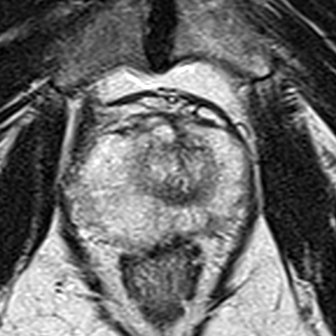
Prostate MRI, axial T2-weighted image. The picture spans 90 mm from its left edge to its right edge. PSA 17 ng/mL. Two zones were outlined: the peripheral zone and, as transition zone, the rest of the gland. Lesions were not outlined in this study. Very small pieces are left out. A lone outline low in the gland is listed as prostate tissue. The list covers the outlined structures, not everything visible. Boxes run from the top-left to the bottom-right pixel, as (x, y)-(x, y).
The peripheral zone (PZ) is at box (70, 123)-(248, 249). Transition zone: box (140, 125)-(210, 198). The gland measures 48 mm transverse by 34 mm anteroposterior on this slice. The peripheral zone has higher T2 signal than the transition zone.